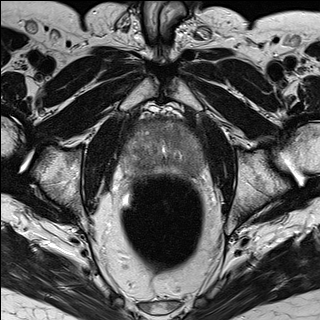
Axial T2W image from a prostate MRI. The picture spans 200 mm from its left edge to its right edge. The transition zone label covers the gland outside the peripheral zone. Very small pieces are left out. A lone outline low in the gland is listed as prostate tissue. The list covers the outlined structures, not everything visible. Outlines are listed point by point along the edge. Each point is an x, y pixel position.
Level: apex. Outlined prostate tissue: outline 158,115 175,119 196,133 207,154 199,173 188,179 159,174 138,180 127,172 121,151 129,129.